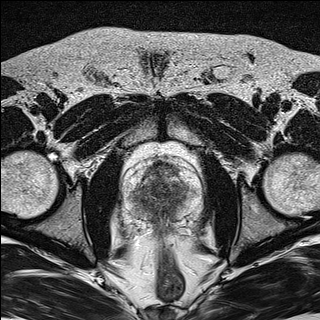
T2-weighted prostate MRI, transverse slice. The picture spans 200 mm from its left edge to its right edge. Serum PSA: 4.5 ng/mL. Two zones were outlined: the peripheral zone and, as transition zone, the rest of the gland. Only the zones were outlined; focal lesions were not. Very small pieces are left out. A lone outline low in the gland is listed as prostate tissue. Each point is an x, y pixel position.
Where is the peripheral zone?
(193, 190).
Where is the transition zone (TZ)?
(162, 188).